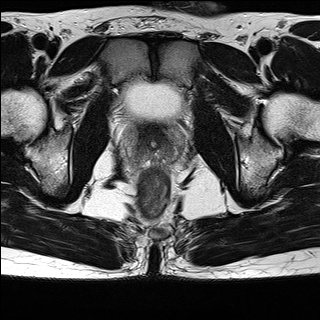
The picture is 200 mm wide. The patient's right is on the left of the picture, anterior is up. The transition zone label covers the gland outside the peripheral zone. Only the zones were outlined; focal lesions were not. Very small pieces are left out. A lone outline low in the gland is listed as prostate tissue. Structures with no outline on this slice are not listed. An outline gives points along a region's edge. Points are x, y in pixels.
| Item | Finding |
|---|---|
| Study | Axial T2-weighted MRI of the prostate |
| Peripheral zone (PZ) | outline 138,124 139,142 147,150 159,149 164,145 166,125 176,128 184,139 181,156 169,164 146,167 134,165 125,157 122,142 125,132 |
| Transition zone | outline 153,122 166,125 166,142 160,149 146,150 139,143 138,124 |
| Peripheral zone signal | hyperintense to the transition zone |